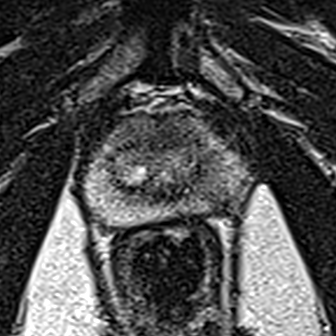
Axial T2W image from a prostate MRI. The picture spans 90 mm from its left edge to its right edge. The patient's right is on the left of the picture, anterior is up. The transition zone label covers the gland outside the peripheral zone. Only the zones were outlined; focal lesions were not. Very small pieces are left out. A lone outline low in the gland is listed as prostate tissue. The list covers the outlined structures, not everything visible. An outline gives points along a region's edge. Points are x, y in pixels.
Findings: The peripheral zone (PZ) is at outline 183,118 200,121 245,163 245,188 238,200 216,212 179,219 142,223 97,219 84,197 86,175 112,133 117,134 117,145 110,168 128,193 176,195 194,186 203,173 205,155 183,126. Position of the transition zone (TZ): outline 136,114 179,116 203,147 203,174 193,188 177,195 136,195 115,181 110,164 117,128. The gland measures 44 mm transverse by 29 mm anteroposterior on this slice. The peripheral zone has higher T2 signal than the transition zone.